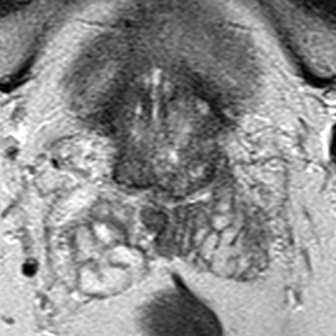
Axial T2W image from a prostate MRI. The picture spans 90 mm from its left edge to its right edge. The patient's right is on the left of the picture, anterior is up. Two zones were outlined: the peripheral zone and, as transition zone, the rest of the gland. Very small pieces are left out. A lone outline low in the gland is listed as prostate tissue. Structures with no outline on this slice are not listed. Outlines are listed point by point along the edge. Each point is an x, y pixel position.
Level: base. Peripheral zone: outline 179,90 206,97 221,123 211,178 186,192 133,180 114,130 124,101, except outline 176,99 196,99 206,107 209,134 188,162 161,169 128,144 121,117 134,106 158,108. Position of the transition zone (TZ): outline 176,99 196,99 206,107 209,134 188,162 161,169 128,144 121,117 134,106 158,108.